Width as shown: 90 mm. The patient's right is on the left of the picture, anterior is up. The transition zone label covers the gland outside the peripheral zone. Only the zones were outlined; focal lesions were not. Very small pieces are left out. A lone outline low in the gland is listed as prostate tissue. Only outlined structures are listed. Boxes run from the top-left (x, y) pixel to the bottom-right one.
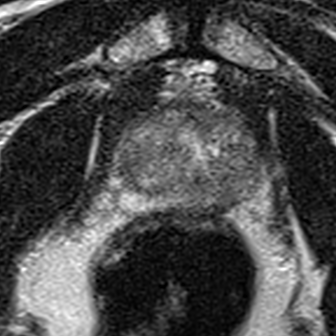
- Axial T2W image from a prostate MRI.
- The slice passes through the prostate at the apex.
- The outlined prostate tissue is at box (119, 104) to (259, 209).